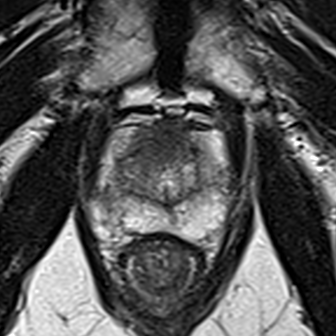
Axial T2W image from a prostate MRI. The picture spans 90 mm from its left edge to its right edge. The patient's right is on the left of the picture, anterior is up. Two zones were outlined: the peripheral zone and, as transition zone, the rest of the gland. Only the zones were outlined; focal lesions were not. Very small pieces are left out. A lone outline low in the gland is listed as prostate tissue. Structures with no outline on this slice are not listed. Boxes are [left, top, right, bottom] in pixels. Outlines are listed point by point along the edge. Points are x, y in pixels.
{"peripheral zone (PZ)": "outline 192,127 215,132 226,146 233,169 233,196 224,222 204,239 189,239 171,227 148,232 126,229 108,213 100,194 108,143 119,132 134,129 135,140 117,159 119,183 128,192 170,204 198,188 198,149 189,137", "transition zone (TZ)": "box [117, 120, 198, 204]", "gland size": "36 x 32 mm (transverse x anteroposterior)", "peripheral zone signal": "hyperintense to the transition zone"}